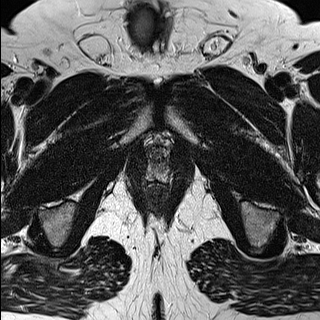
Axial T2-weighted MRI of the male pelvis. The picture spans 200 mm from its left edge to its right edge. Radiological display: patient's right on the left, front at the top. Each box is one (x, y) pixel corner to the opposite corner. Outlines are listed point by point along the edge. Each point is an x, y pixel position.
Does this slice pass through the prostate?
No. The slice is inferior to the prostate apex.